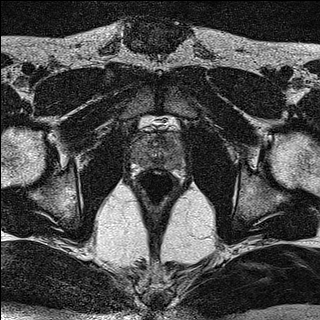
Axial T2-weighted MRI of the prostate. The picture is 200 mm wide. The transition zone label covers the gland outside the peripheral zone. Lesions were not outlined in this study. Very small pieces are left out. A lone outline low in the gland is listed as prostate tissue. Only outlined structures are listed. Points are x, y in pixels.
The peripheral zone is at (139, 157). Position of the transition zone (TZ): (158, 149).